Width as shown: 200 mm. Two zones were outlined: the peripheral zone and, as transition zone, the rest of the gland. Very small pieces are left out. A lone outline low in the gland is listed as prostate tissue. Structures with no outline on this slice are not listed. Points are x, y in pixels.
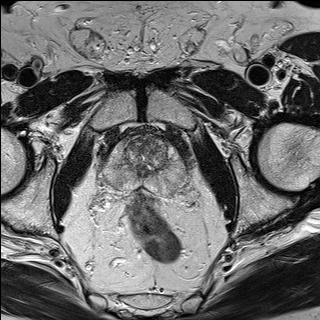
Findings: Axial T2W image from a prostate MRI. Peripheral zone (PZ): (168, 178). Transition zone: (145, 152). About 30% of the gland's area here is transition zone. The peripheral zone is hyperintense to the transition zone.